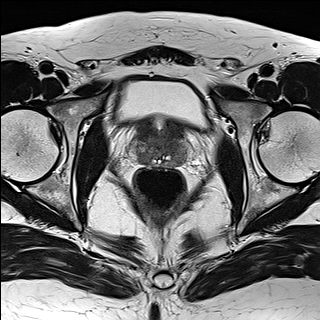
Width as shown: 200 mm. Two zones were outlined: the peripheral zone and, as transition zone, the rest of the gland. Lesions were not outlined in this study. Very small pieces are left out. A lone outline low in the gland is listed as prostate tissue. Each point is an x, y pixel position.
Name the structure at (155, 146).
The transition zone.
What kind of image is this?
Axial T2-weighted MRI of the prostate.
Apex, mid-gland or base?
Base.